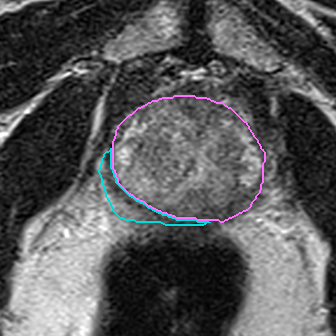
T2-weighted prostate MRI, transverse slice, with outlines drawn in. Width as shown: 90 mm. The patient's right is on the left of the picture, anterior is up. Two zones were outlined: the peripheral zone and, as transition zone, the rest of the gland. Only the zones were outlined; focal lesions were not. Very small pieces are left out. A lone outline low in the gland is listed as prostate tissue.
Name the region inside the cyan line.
The peripheral zone.
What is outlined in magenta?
The transition zone.
The gland measures 45 mm transverse by 35 mm anteroposterior on this slice. About 90% of the gland's area here is transition zone.